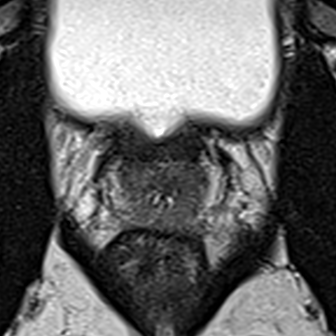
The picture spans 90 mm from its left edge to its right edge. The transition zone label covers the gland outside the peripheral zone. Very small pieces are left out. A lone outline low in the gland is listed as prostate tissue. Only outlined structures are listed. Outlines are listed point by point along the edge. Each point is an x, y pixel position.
Findings: Axial T2W image from a prostate MRI. This slice is at the base. The transition zone is at outline 140,160 202,169 210,182 202,213 165,225 124,217 113,181.